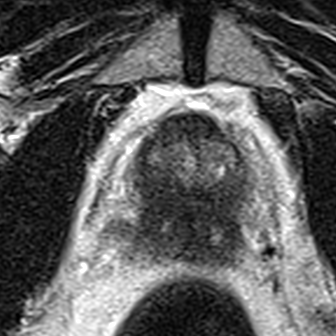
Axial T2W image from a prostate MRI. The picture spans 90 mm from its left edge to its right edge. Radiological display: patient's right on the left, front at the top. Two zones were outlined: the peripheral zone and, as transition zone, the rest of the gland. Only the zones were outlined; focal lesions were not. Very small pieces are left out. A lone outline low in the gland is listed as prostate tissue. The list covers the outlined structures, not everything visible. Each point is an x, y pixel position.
Peripheral zone: (130, 220). The transition zone (TZ) is at (189, 166). The gland measures 47 mm transverse by 42 mm anteroposterior on this slice. The peripheral zone has higher T2 signal than the transition zone.